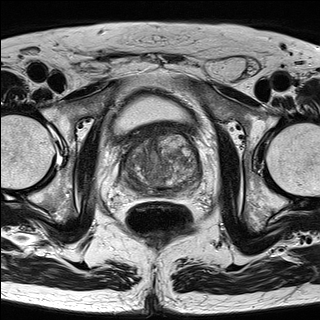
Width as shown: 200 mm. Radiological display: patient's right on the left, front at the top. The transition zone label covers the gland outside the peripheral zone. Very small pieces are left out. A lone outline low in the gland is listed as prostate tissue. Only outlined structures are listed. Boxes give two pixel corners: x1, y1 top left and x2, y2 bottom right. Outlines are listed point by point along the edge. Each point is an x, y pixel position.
- Axial T2W image from a prostate MRI.
- Peripheral zone: outline 128,157 127,168 131,176 139,184 153,189 172,190 184,185 195,174 198,165 198,158 202,164 202,173 196,185 184,193 176,196 154,196 146,193 134,191 127,186 121,175 122,164.
- Position of the transition zone (TZ): box x1=127 y1=132 x2=198 y2=190.
- The gland measures 51 mm transverse by 40 mm anteroposterior on this slice.
- The transition zone makes up about 80% of the gland's cross-section.